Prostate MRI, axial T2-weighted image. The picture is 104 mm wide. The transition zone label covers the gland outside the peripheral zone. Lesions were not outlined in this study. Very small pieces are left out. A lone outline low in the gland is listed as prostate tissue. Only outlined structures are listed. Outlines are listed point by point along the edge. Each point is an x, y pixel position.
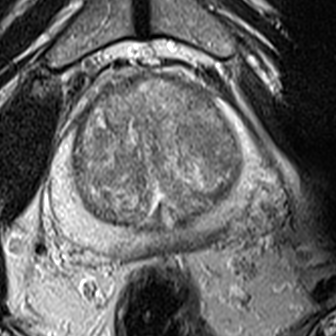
Findings: The peripheral zone is at outline 216,96 245,122 261,160 255,190 229,224 205,242 138,257 111,257 80,246 66,234 54,216 50,180 52,164 79,122 76,175 82,197 95,214 125,226 157,230 208,210 233,183 241,162 241,145. Position of the transition zone (TZ): outline 143,73 213,92 243,144 236,180 220,201 158,232 93,215 74,176 83,114 112,86. About 70% of the gland's area here is transition zone. The peripheral zone is hyperintense to the transition zone.